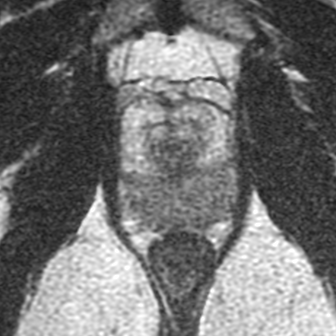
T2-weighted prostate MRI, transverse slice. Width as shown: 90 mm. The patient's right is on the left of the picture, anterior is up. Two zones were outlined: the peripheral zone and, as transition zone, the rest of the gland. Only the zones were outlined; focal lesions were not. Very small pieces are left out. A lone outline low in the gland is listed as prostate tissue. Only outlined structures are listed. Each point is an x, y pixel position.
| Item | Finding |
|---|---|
| Level | apex |
| Peripheral zone | (200, 197) |
| Transition zone | (174, 148) |
| Gland size | 30 x 35 mm (transverse x anteroposterior) |